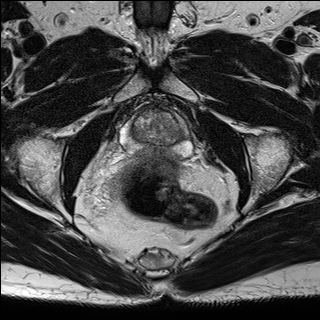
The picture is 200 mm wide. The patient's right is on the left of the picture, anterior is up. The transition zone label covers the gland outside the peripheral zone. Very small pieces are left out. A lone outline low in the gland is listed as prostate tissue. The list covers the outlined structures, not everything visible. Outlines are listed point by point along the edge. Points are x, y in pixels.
- T2-weighted prostate MRI, transverse slice.
- This slice is at the mid-gland.
- The peripheral zone is at outline (173, 111) (184, 117) (194, 140) (194, 153) (189, 159) (168, 157) (149, 151) (130, 152) (122, 147) (120, 143) (121, 129) (134, 112) (138, 112) (138, 115) (132, 125) (132, 134) (136, 139) (143, 143) (150, 142) (165, 146) (173, 146) (176, 144) (182, 136) (182, 132).
- The transition zone is at outline (143, 105) (173, 110) (183, 131) (177, 145) (142, 144) (132, 137) (131, 124) (137, 115) (134, 111).
- The transition zone makes up about 55% of the gland's cross-section.
- The peripheral zone is hyperintense to the transition zone.